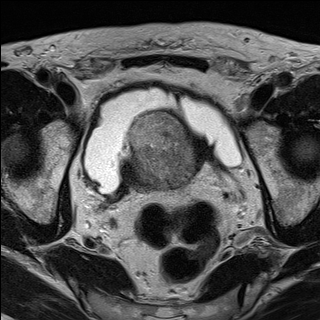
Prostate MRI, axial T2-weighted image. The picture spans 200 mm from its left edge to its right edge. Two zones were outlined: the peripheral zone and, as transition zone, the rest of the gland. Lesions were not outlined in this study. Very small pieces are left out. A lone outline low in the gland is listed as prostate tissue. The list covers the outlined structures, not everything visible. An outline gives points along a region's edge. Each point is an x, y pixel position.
The transition zone (TZ) is at outline (153, 110) (177, 116) (195, 143) (190, 166) (166, 183) (148, 179) (131, 160) (126, 146) (125, 131) (131, 122).